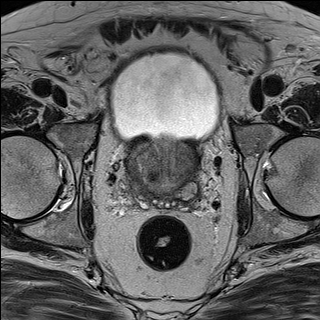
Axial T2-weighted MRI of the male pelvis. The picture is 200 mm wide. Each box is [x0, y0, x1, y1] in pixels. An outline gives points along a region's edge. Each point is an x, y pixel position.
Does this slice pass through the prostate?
Yes.
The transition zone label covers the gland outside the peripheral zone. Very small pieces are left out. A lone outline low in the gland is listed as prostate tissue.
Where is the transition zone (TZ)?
Outline 164,139 185,142 198,156 198,190 189,202 148,199 129,180 124,165 130,152 139,145.